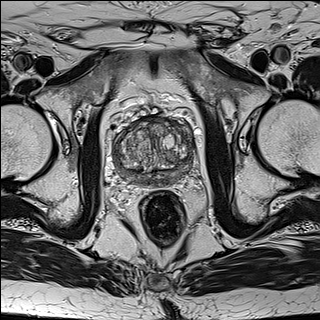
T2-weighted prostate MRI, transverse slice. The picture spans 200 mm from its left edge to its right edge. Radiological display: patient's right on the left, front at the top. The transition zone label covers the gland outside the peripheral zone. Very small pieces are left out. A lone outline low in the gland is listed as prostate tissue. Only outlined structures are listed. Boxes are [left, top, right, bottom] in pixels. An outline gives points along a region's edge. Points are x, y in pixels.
This slice is at the mid-gland. The peripheral zone is at outline 179,122 188,128 191,133 193,139 194,158 192,167 177,182 167,186 147,187 131,183 121,176 113,162 113,146 115,140 129,127 130,131 121,139 118,153 122,164 127,169 132,171 136,170 143,173 150,173 154,171 168,171 176,168 188,155 187,140. The transition zone is at box [118, 117, 188, 173]. The gland measures 51 mm transverse by 44 mm anteroposterior on this slice.